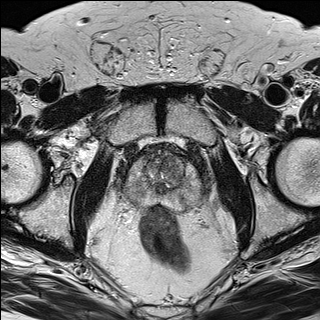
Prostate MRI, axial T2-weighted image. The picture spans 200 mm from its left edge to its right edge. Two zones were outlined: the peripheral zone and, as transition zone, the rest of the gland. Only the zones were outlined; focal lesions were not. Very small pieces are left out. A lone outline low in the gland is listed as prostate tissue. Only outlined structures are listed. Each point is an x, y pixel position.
Peripheral zone: (185, 195). Transition zone: (162, 168). About 35% of the gland's area here is transition zone. The peripheral zone is hyperintense to the transition zone.